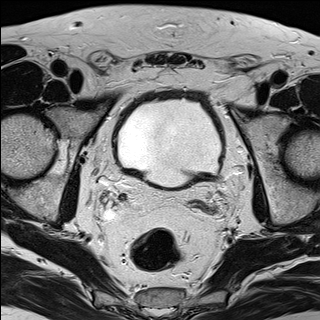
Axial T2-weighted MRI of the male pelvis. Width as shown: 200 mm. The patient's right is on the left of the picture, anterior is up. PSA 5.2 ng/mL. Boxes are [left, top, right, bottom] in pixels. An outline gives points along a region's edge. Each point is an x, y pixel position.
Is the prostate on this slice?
No. The slice is superior to the prostate base.